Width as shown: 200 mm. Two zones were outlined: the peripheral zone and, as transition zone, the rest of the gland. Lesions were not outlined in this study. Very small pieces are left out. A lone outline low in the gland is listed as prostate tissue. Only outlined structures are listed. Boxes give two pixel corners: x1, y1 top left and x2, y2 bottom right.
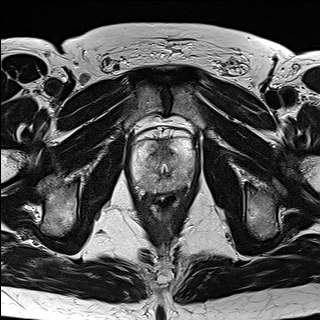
T2-weighted prostate MRI, transverse slice. Level: apex. Position of the peripheral zone (PZ): box x1=133 y1=138 x2=195 y2=190. Transition zone (TZ): box x1=148 y1=140 x2=176 y2=175. The transition zone makes up about 25% of the gland's cross-section. The peripheral zone is hyperintense to the transition zone.